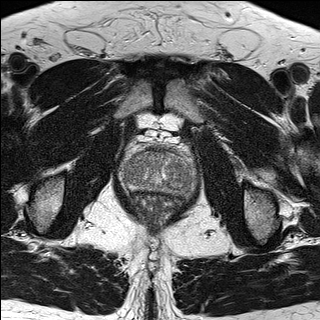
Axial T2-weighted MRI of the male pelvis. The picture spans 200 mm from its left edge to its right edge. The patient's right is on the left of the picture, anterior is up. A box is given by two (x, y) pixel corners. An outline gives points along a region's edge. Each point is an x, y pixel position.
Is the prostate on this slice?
Yes.
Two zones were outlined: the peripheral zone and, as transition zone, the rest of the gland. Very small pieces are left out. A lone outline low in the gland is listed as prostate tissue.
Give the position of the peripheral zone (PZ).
Outline (143, 142) (170, 145) (187, 153) (196, 168) (195, 191) (188, 196) (172, 197) (160, 191) (139, 193) (126, 187) (120, 174) (122, 159) (130, 148), with a gap at outline (148, 150) (169, 152) (180, 157) (188, 170) (189, 181) (186, 187) (173, 190) (163, 186) (135, 186) (129, 183) (126, 172) (130, 161) (137, 154).
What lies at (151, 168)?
The transition zone.